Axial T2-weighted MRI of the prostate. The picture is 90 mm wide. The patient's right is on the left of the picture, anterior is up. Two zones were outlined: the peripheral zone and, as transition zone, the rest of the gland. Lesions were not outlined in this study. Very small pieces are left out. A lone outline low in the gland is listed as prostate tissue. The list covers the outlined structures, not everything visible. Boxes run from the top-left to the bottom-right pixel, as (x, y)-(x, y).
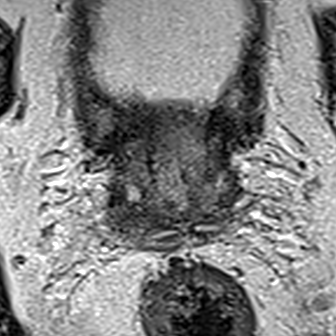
The transition zone (TZ) is at box (120, 112)-(235, 222).